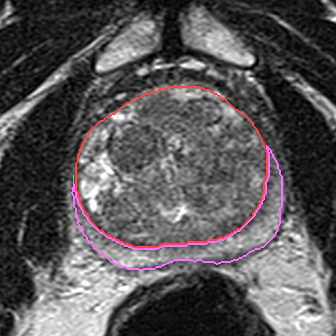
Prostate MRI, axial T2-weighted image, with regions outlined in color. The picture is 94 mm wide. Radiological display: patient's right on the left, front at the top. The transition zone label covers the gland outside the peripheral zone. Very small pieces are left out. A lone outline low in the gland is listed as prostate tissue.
- Magenta: the peripheral zone (PZ).
- The red line outlines the transition zone (TZ).
Level: mid-gland. The gland measures 59 mm transverse by 52 mm anteroposterior on this slice.